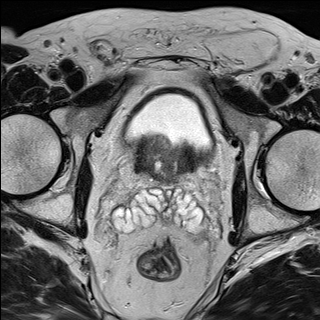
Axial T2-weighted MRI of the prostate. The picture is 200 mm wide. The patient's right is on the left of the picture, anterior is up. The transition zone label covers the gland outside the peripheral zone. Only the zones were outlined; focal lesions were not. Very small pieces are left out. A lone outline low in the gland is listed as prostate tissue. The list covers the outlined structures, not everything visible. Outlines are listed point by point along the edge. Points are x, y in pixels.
{"level": "base", "transition zone": "outline 156,136 167,139 184,154 183,169 170,180 157,180 144,162 147,142"}